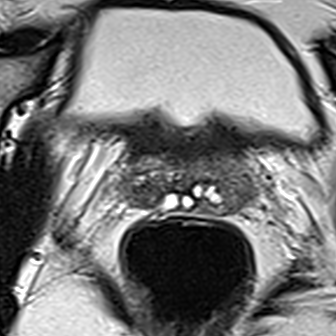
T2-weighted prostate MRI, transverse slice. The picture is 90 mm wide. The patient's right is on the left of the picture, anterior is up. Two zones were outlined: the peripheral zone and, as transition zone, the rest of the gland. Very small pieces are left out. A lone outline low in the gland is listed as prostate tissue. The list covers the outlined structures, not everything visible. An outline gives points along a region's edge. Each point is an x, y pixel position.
{"level": "base", "transition zone (TZ)": "outline 172,135 208,135 235,145 252,172 251,191 232,204 211,185 196,184 148,203 135,200 126,189 130,167 149,145"}